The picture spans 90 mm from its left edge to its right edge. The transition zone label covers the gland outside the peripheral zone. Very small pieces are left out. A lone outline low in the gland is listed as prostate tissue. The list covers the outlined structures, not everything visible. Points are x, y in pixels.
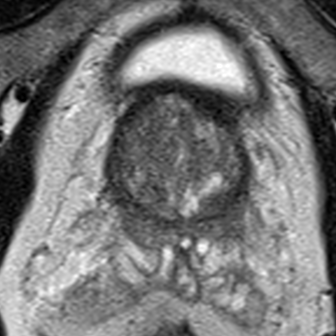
Findings: T2-weighted prostate MRI, transverse slice. Peripheral zone: (142, 228). Position of the transition zone: (177, 159). The gland measures 36 mm transverse by 43 mm anteroposterior on this slice. The transition zone makes up about 85% of the gland's cross-section.